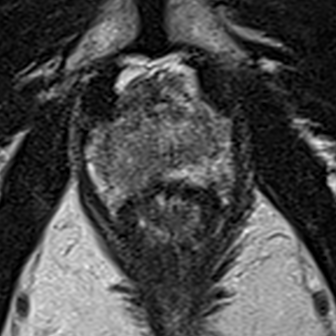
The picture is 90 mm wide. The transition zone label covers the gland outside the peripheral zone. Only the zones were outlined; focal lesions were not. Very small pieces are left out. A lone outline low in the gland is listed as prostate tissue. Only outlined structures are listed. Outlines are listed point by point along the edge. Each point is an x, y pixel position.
Axial T2W image from a prostate MRI. Level: apex. Position of the outlined prostate tissue: outline 149,91 193,98 226,124 238,163 226,193 160,177 118,205 100,195 86,160 93,126 121,98.